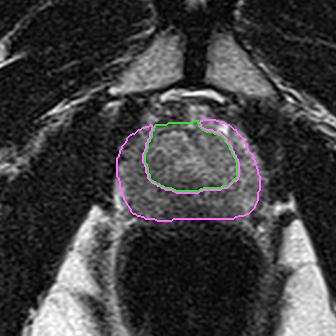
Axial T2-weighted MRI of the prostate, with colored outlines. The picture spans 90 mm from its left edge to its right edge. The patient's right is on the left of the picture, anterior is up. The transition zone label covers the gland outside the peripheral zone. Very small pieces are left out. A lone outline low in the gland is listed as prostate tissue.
Magenta: the peripheral zone (PZ). Green: the transition zone.
The slice passes through the prostate at the mid-gland. The transition zone makes up about 45% of the gland's cross-section.